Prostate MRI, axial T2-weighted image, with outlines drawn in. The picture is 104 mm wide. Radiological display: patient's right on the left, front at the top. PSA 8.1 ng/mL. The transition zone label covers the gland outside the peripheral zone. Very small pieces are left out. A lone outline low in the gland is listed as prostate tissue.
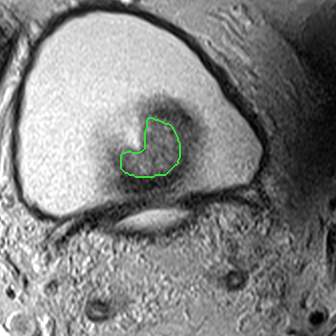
{"green": "transition zone (TZ)"}